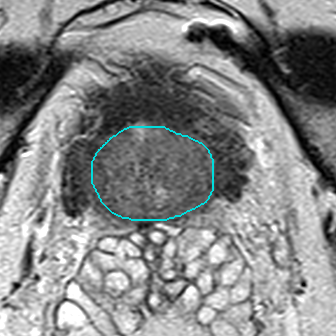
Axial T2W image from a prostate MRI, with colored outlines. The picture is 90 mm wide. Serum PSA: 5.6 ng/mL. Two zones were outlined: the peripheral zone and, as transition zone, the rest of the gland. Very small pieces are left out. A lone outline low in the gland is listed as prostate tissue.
- The cyan line outlines the transition zone (TZ).
The slice passes through the prostate at the base.